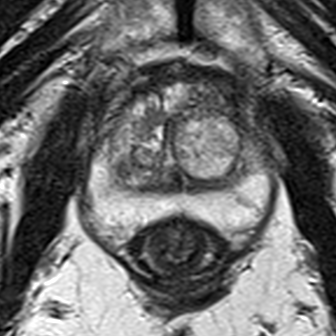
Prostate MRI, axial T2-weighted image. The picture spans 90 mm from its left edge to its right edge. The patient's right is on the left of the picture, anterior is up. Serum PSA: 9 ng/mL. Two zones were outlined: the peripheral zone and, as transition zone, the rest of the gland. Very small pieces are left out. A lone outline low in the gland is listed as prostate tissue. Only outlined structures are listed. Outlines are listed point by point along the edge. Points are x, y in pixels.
- Position of the peripheral zone: outline 109,127 107,148 115,167 130,182 160,191 199,191 229,182 254,162 260,143 273,164 273,193 261,224 249,233 220,233 174,215 135,231 115,233 98,226 89,212 86,182 96,143.
- Position of the transition zone: outline 182,78 212,81 237,97 258,121 260,153 242,176 209,190 145,190 109,161 109,124 133,95.
- The gland measures 50 mm transverse by 41 mm anteroposterior on this slice.
- The peripheral zone has higher T2 signal than the transition zone.